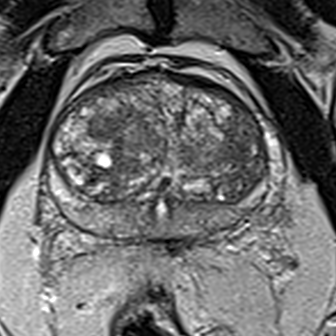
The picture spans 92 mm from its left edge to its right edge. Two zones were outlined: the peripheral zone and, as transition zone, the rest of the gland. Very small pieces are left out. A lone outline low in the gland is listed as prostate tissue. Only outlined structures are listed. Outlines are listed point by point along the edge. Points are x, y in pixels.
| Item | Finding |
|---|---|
| Study | Prostate MRI, axial T2-weighted image |
| Level | mid-gland |
| Peripheral zone | outline 48,158 57,164 69,188 80,196 116,203 149,196 231,203 243,198 267,174 267,180 254,211 227,225 182,237 115,237 85,232 71,222 53,197 46,177 |
| Transition zone | outline 141,69 169,69 242,102 269,164 244,199 116,204 69,189 47,155 62,112 91,88 |